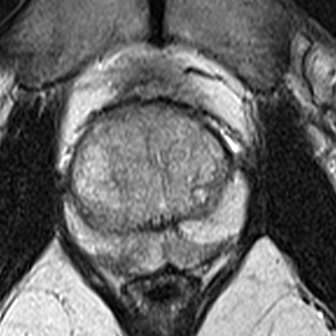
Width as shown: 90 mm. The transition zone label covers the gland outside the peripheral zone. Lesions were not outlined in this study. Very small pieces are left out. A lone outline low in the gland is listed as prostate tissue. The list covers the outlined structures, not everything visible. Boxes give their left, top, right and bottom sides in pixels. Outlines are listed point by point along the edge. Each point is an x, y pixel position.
Axial T2W image from a prostate MRI. Position of the peripheral zone: outline (236, 159) (250, 195) (247, 221) (232, 240) (192, 267) (166, 265) (152, 274) (121, 272) (88, 252) (66, 222) (67, 192) (85, 220) (103, 230) (141, 228) (200, 215) (218, 202) (223, 180). The transition zone (TZ) is at box left=67, top=100, right=234, bottom=231. About 65% of the gland's area here is transition zone.